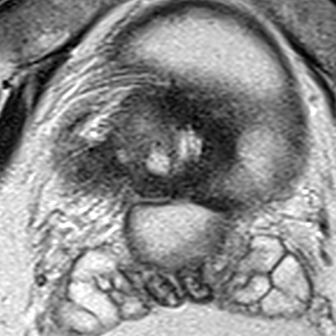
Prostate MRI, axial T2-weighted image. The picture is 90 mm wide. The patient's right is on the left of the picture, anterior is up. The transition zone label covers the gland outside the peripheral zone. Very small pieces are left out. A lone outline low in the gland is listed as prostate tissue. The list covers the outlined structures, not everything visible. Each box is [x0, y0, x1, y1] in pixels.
- The slice passes through the prostate at the base.
- Position of the transition zone (TZ): box [113, 99, 183, 176].